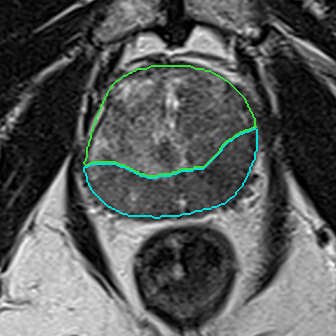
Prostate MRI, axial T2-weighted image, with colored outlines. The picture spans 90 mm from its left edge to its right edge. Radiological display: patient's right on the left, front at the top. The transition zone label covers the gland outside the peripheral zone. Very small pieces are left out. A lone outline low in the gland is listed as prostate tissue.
Outlines: Outlined in cyan: the peripheral zone (PZ). Outlined in green: the transition zone (TZ).
This slice is at the mid-gland. The gland measures 47 mm transverse by 41 mm anteroposterior on this slice. The transition zone makes up about 65% of the gland's cross-section.